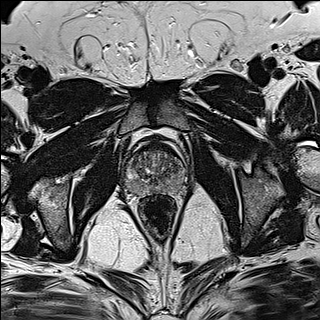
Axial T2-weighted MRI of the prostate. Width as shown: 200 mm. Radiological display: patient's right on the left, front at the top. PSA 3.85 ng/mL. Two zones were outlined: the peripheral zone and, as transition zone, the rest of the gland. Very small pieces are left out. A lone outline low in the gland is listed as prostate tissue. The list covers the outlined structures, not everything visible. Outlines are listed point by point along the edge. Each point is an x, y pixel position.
Findings: Level: mid-gland. The peripheral zone is at outline (134, 156) (134, 167) (137, 173) (144, 181) (148, 183) (154, 183) (165, 177) (173, 175) (177, 171) (177, 166) (173, 156) (176, 157) (184, 165) (185, 178) (183, 185) (177, 191) (173, 192) (157, 189) (143, 194) (131, 192) (126, 187) (125, 175) (128, 164). Position of the transition zone: outline (145, 150) (172, 155) (178, 172) (155, 183) (143, 181) (134, 168) (134, 156). The peripheral zone is hyperintense to the transition zone.